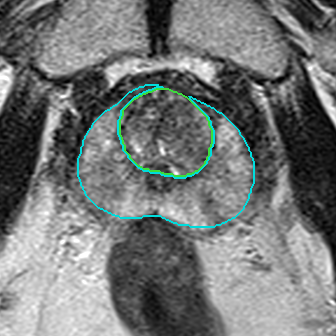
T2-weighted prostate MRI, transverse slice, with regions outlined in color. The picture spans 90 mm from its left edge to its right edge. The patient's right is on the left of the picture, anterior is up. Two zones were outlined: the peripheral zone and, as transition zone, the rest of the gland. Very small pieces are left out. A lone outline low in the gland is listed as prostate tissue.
The cyan line outlines the peripheral zone. The green line outlines the transition zone (TZ).
On this slice the prostate is 48 mm wide and 39 mm front to back. About 35% of the gland's area here is transition zone. The peripheral zone is hyperintense to the transition zone.